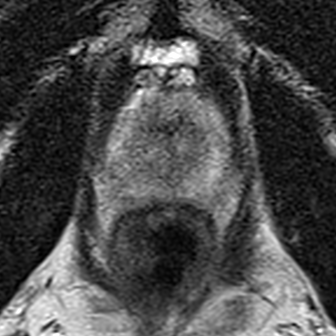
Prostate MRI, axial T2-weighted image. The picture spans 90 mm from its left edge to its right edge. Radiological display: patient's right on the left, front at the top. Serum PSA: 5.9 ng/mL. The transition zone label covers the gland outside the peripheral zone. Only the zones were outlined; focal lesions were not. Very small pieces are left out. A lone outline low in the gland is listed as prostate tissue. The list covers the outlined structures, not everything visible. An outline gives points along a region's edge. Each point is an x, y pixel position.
Findings: Position of the peripheral zone: outline (143, 85) (206, 92) (226, 110) (240, 147) (230, 205) (119, 208) (96, 195) (98, 144), with a gap at outline (178, 110) (201, 130) (210, 159) (194, 176) (167, 182) (133, 155) (131, 139) (138, 126). Transition zone (TZ): outline (178, 110) (201, 130) (210, 159) (194, 176) (167, 182) (133, 155) (131, 139) (138, 126). On this slice the prostate is 39 mm wide and 33 mm front to back.